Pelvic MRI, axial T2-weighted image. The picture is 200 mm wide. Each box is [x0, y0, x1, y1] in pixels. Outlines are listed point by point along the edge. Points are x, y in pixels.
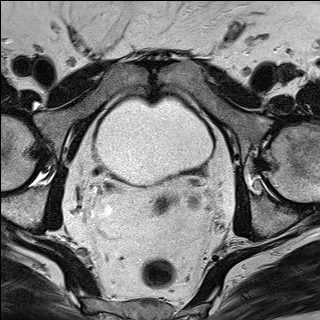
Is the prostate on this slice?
No. The slice is superior to the prostate base.